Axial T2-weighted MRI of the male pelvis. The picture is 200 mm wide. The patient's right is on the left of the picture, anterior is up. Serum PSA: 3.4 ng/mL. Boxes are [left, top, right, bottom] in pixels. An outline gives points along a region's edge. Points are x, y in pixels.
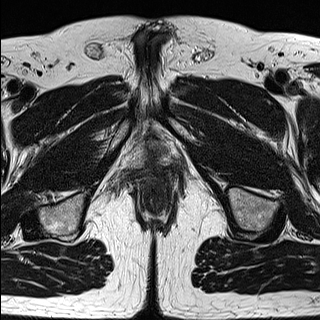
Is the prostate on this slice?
No. The slice is inferior to the prostate apex.